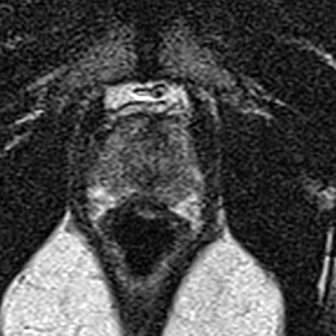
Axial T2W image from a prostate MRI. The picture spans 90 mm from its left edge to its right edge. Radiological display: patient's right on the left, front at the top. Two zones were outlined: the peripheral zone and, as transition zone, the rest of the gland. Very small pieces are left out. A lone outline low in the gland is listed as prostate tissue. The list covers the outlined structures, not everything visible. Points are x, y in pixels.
{"level": "apex", "peripheral zone": "(109, 175)", "transition zone (TZ)": "(150, 159)", "gland size": "27 x 22 mm (transverse x anteroposterior)", "transition zone share": "about 45% of the gland's area", "peripheral zone signal": "hyperintense to the transition zone"}